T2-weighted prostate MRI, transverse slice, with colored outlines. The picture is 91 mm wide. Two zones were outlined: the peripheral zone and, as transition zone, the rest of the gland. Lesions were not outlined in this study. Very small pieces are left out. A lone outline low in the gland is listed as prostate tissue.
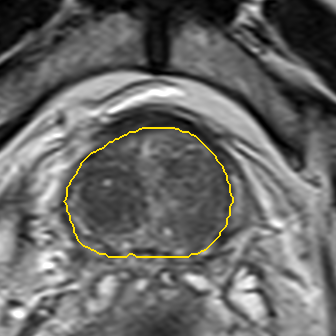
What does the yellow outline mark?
The transition zone (TZ).